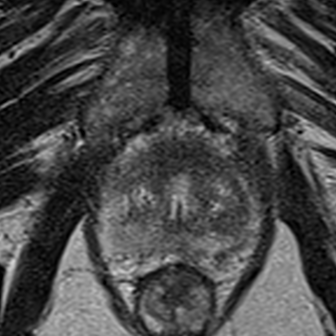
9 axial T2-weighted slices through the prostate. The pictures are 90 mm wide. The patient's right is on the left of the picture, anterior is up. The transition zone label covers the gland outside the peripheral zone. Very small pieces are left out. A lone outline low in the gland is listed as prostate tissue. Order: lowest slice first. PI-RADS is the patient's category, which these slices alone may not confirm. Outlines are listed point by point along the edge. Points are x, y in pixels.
Picture 1, apex. The peripheral zone (PZ) is at outline (112, 160) (113, 183) (118, 197) (127, 211) (148, 227) (176, 234) (199, 234) (226, 224) (248, 207) (246, 238) (234, 252) (220, 259) (197, 259) (182, 251) (168, 257) (145, 259) (114, 255) (104, 247) (97, 233) (97, 192) (104, 169).
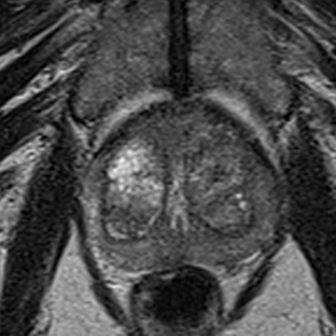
Picture 2, apex. The peripheral zone (PZ) is at outline (121, 132) (104, 182) (104, 228) (117, 243) (133, 245) (151, 234) (184, 229) (208, 229) (218, 234) (247, 231) (260, 216) (260, 200) (239, 146) (240, 137) (264, 161) (276, 190) (274, 228) (262, 252) (236, 264) (205, 264) (183, 257) (149, 269) (126, 269) (106, 259) (92, 235) (83, 190) (92, 167).
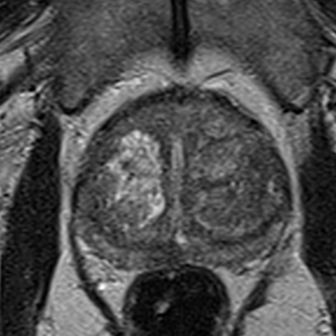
Picture 3, mid-gland. The peripheral zone (PZ) is at outline (76, 200) (100, 231) (119, 245) (145, 245) (170, 238) (194, 243) (233, 243) (256, 234) (283, 211) (283, 222) (269, 247) (245, 262) (214, 266) (184, 257) (166, 257) (154, 264) (125, 266) (100, 257) (83, 240) (76, 219).
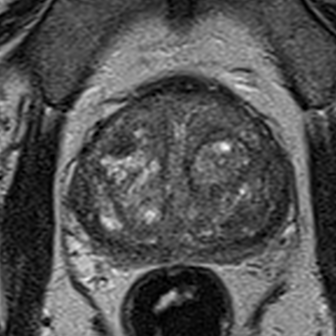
Picture 4, mid-gland. The peripheral zone (PZ) is at outline (272, 226) (272, 235) (267, 243) (254, 255) (244, 259) (171, 259) (165, 262) (126, 262) (118, 259) (100, 248) (83, 230) (122, 248) (139, 248) (144, 245) (213, 248) (248, 241) (263, 234).
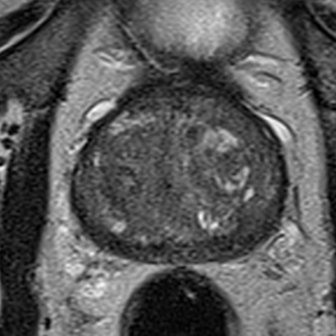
Picture 5. The transition zone is at outline (167, 89) (219, 97) (278, 157) (278, 214) (229, 259) (123, 259) (76, 215) (74, 176) (91, 138) (133, 97).
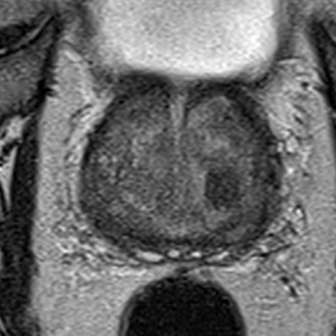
Picture 6. The transition zone is at outline (158, 90) (222, 93) (259, 125) (268, 198) (249, 232) (228, 242) (120, 239) (94, 220) (84, 198) (89, 148) (128, 102).
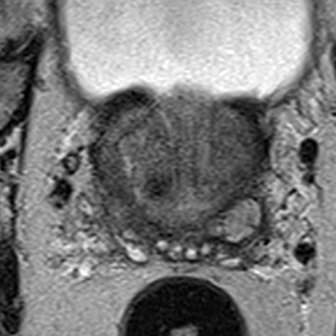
Picture 7. Transition zone: outline (184, 100) (243, 110) (261, 139) (261, 217) (241, 244) (146, 237) (101, 195) (90, 160) (103, 128) (133, 109).
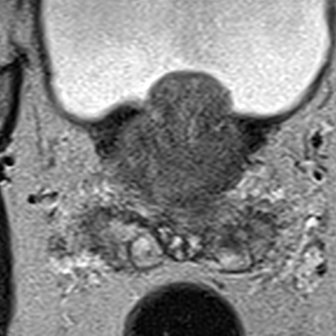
Picture 8, base. Position of the transition zone: outline (174, 71) (216, 79) (243, 138) (231, 176) (186, 201) (143, 190) (116, 156) (116, 136).
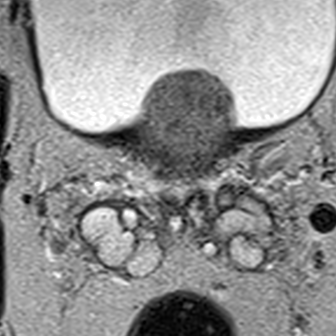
Picture 9, base. Transition zone: outline (172, 74) (206, 74) (231, 100) (231, 135) (204, 162) (169, 162) (145, 138) (142, 108).
At its widest the gland measures about 56 mm transverse by 46 mm anteroposterior. The transition zone accounts for about 90% of the outlined gland volume. Assessment category: PI-RADS 4 (clinically significant cancer likely).